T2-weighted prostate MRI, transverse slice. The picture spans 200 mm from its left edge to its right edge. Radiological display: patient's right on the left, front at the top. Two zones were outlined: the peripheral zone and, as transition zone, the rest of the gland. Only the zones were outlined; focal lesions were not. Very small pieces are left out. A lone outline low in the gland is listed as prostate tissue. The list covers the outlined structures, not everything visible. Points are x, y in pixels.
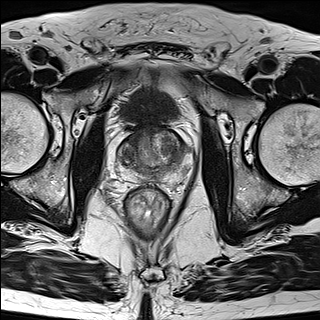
The peripheral zone is at (179, 170). Transition zone (TZ): (152, 151). The peripheral zone has higher T2 signal than the transition zone.